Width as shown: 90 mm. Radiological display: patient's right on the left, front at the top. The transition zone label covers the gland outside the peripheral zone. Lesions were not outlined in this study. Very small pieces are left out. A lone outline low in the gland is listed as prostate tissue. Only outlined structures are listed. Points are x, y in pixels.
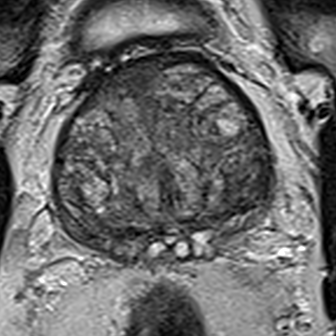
- Axial T2W image from a prostate MRI.
- Position of the transition zone: (164, 148).